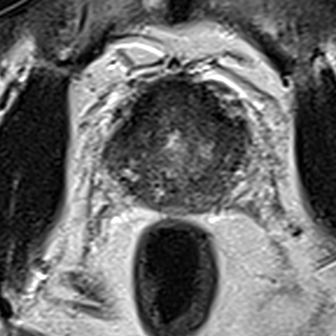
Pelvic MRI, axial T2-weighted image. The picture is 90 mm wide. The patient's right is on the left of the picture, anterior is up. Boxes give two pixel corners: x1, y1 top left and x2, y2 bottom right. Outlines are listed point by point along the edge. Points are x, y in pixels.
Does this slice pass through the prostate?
Yes.
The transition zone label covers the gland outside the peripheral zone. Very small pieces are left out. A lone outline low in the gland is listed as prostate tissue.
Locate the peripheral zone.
Outline 168,78 216,82 237,95 253,126 253,162 241,187 195,215 143,208 118,191 106,164 118,117, with a gap at outline 171,84 206,93 240,135 228,189 197,209 149,204 109,164 129,115.
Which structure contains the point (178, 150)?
The transition zone.